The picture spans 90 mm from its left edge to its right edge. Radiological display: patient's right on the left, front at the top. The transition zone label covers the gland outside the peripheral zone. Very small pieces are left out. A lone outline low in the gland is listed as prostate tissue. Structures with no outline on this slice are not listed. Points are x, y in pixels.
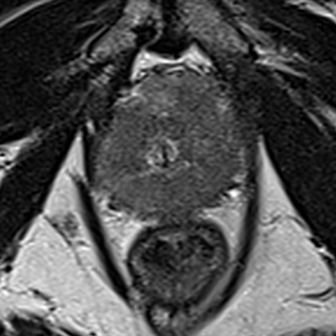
{"study": "Axial T2W image from a prostate MRI", "outlined prostate tissue": "(176, 138)"}